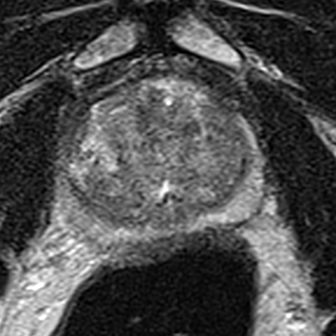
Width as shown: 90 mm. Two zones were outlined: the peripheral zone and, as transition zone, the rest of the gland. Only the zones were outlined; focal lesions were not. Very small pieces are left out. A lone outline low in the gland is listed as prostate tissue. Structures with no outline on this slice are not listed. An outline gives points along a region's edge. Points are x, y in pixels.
Prostate MRI, axial T2-weighted image. Peripheral zone (PZ): outline 239,115 250,125 261,147 264,167 261,196 246,215 176,236 132,245 100,243 84,235 70,221 58,189 61,173 65,173 83,205 100,217 119,224 169,226 188,219 196,212 211,210 220,205 243,182 250,163 247,141 238,127. Transition zone (TZ): outline 156,78 200,88 239,113 248,175 224,204 179,225 109,223 74,196 62,172 67,147 97,102. About 80% of the gland's area here is transition zone.